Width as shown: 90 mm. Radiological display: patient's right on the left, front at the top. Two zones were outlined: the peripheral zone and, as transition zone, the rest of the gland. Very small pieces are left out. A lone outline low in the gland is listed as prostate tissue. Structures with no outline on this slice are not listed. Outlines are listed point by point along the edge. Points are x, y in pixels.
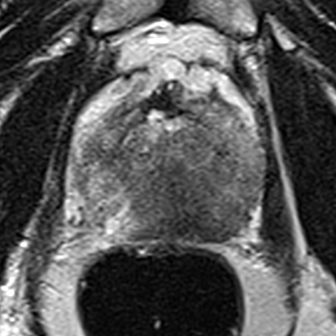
{"study": "T2-weighted prostate MRI, transverse slice", "level": "mid-gland", "peripheral zone (PZ)": "outline 187,88 205,90 240,111 264,149 264,187 250,217 212,242 141,239 104,230 85,214 70,182 73,130 94,97 152,91 152,103 115,154 117,179 129,194 153,204 188,207 229,184 234,168 226,147 178,104", "transition zone": "outline 162,90 181,91 182,106 231,151 231,186 207,204 152,206 115,181 117,145", "transition zone share": "about 40% of the gland's area"}